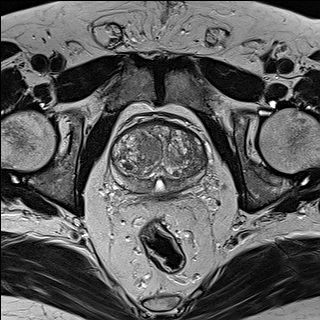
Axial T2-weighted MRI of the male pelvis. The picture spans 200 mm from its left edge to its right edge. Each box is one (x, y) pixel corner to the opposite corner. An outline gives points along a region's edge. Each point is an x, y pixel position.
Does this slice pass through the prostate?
Yes.
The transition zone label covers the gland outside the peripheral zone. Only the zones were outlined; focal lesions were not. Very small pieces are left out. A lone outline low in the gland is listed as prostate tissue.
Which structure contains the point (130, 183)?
The peripheral zone.
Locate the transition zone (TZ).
Outline 151,123 174,126 199,137 205,149 206,166 180,179 145,180 121,173 110,156 114,142 127,131.
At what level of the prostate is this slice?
Mid-gland.